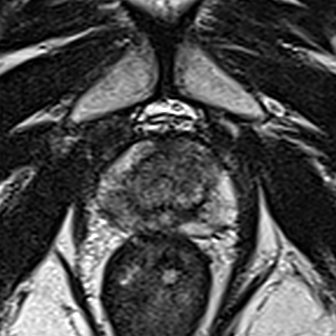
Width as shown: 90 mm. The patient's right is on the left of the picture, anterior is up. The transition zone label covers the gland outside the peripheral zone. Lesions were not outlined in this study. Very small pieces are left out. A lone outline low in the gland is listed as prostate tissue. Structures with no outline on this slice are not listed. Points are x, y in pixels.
- Axial T2W image from a prostate MRI.
- Peripheral zone (PZ): (218, 209).
- Position of the transition zone (TZ): (168, 180).
- About 45% of the gland's area here is transition zone.
- The peripheral zone has higher T2 signal than the transition zone.